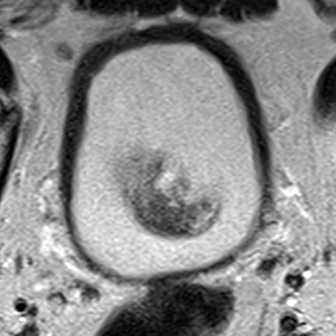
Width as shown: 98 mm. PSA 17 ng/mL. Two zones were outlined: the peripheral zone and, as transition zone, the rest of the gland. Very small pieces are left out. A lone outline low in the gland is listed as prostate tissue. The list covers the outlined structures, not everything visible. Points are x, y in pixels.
Findings: Prostate MRI, axial T2-weighted image. This slice is at the base. Transition zone: (159, 194).